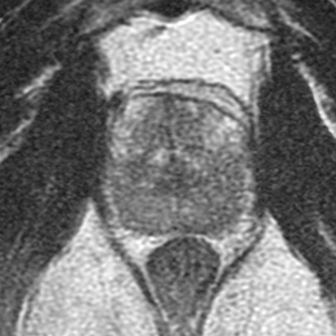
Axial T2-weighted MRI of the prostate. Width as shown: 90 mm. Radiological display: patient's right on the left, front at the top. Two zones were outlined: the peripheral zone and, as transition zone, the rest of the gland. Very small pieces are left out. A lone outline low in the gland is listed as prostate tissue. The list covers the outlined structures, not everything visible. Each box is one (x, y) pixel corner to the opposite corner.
{"peripheral zone (PZ)": "box (108, 97) to (253, 234)", "transition zone": "box (130, 95) to (212, 193)", "gland size": "39 x 37 mm (transverse x anteroposterior)", "transition zone share": "about 35% of the gland's area"}